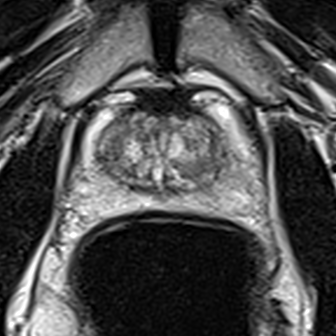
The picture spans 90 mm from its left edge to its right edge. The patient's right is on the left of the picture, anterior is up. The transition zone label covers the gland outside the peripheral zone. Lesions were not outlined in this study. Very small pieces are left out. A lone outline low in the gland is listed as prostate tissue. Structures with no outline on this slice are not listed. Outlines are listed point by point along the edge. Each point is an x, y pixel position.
- T2-weighted prostate MRI, transverse slice.
- Level: mid-gland.
- Position of the peripheral zone: outline (117, 108) (123, 108) (123, 112) (105, 126) (98, 142) (100, 163) (107, 175) (116, 182) (157, 193) (190, 194) (208, 187) (222, 163) (226, 142) (217, 121) (204, 108) (226, 108) (238, 122) (250, 156) (250, 183) (247, 191) (232, 206) (219, 210) (115, 210) (98, 203) (82, 184) (77, 168) (79, 145) (87, 126) (98, 113).
- Transition zone (TZ): outline (123, 106) (213, 113) (228, 152) (211, 188) (156, 195) (108, 179) (96, 141).
- About 60% of the gland's area here is transition zone.
- The peripheral zone has higher T2 signal than the transition zone.